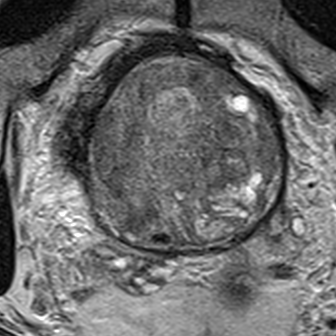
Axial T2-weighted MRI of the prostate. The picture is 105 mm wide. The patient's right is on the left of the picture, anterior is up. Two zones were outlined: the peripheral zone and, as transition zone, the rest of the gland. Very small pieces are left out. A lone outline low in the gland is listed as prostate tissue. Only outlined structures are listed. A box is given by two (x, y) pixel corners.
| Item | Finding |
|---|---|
| Transition zone | box (85, 48)-(287, 250) |